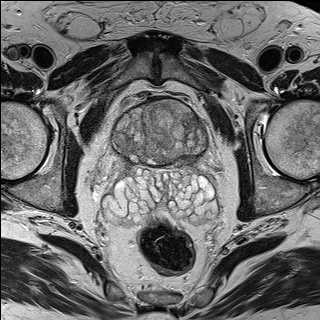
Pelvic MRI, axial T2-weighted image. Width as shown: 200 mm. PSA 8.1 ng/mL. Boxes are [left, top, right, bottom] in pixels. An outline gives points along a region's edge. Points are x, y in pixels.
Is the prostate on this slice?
Yes.
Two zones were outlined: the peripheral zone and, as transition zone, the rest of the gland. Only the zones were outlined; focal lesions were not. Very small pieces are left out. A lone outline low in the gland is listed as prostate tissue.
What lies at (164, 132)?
The transition zone.